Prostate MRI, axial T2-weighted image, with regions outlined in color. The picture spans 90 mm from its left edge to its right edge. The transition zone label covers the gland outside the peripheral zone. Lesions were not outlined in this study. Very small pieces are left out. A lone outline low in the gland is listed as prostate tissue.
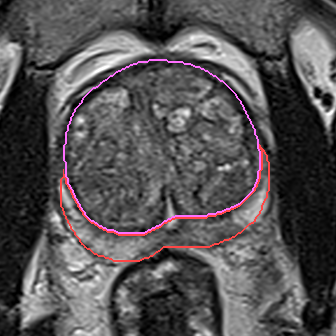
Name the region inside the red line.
The peripheral zone (PZ).
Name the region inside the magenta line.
The transition zone.